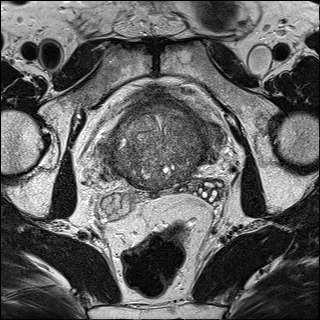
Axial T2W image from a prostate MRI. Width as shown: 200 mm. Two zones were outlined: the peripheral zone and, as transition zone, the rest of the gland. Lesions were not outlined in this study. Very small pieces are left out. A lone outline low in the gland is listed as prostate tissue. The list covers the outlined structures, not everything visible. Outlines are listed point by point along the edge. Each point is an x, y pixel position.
The slice passes through the prostate at the base. Position of the transition zone: outline (148, 106) (177, 110) (187, 118) (199, 138) (199, 156) (190, 171) (163, 188) (138, 183) (122, 172) (115, 161) (122, 128) (130, 117).